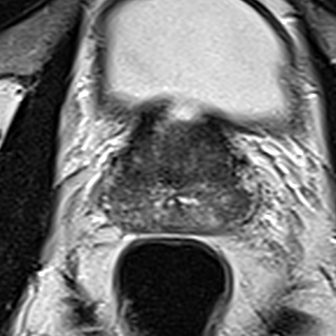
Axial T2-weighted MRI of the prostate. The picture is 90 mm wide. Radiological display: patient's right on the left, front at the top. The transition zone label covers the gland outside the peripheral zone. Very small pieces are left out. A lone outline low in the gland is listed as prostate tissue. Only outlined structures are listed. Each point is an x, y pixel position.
Level: base. The peripheral zone is at (176, 211). Position of the transition zone: (164, 161). On this slice the prostate is 39 mm wide and 28 mm front to back. The peripheral zone has higher T2 signal than the transition zone.